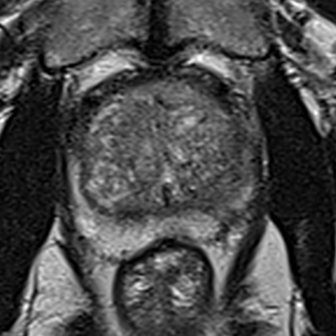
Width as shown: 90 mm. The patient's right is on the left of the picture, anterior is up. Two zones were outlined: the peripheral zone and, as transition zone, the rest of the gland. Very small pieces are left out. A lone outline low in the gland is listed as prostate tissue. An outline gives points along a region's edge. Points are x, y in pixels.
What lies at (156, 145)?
The transition zone.
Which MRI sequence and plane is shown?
Prostate MRI, axial T2-weighted image.
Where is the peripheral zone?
Outline (235, 113) (256, 132) (259, 179) (242, 217) (224, 233) (204, 243) (160, 243) (132, 257) (106, 255) (84, 238) (70, 212) (71, 152) (83, 157) (84, 193) (95, 208) (109, 215) (172, 213) (204, 203) (230, 184) (238, 164).